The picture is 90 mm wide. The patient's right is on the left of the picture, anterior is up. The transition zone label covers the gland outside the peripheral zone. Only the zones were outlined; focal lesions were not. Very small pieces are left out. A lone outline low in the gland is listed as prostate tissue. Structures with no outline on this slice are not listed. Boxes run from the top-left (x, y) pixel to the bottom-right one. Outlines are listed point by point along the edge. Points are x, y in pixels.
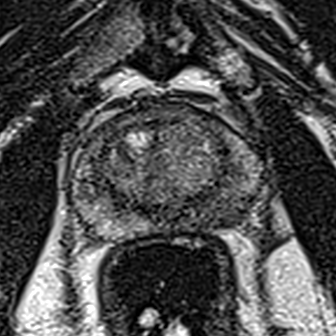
- Prostate MRI, axial T2-weighted image.
- The slice passes through the prostate at the mid-gland.
- Position of the peripheral zone: outline 179,104 217,121 259,159 254,202 232,226 131,240 91,230 69,194 87,144 122,116, with a gap at outline 145,120 193,122 224,145 220,174 204,196 137,207 101,179 104,144.
- Position of the transition zone: box (103, 121) to (222, 205).
- On this slice the prostate is 52 mm wide and 36 mm front to back.